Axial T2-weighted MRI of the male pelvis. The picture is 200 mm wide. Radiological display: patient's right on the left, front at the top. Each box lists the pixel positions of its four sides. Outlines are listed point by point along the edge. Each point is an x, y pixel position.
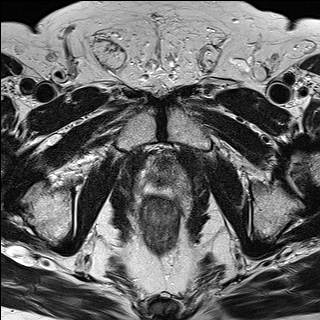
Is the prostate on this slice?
Yes.
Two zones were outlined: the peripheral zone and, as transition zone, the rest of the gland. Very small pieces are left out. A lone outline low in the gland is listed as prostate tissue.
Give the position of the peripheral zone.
(168, 188).
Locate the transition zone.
(163, 169).
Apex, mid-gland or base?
Apex.